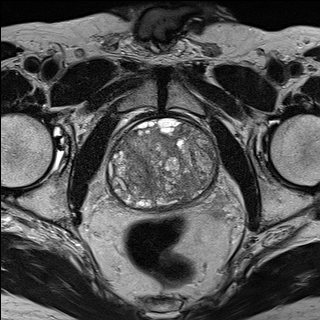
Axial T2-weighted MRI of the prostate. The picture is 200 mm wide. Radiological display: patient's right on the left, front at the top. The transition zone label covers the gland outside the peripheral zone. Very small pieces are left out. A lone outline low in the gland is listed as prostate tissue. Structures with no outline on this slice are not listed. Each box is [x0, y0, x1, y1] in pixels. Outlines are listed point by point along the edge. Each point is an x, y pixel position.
Findings: This slice is at the mid-gland. Peripheral zone: outline 217,171 217,177 211,191 201,202 196,205 173,211 141,211 133,206 162,208 168,206 181,205 190,202 202,194 212,184 216,175. Position of the transition zone (TZ): box [107, 117, 217, 208]. On this slice the prostate is 69 mm wide and 59 mm front to back.